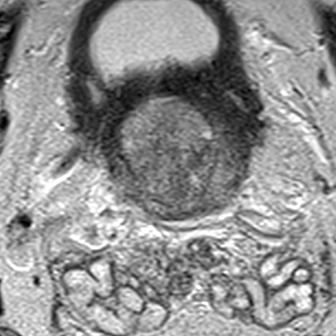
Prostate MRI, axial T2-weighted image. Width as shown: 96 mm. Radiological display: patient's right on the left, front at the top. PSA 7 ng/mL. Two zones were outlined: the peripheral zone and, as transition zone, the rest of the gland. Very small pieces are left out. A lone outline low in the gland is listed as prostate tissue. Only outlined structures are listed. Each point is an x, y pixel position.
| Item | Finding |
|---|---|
| Level | base |
| Transition zone (TZ) | (171, 156) |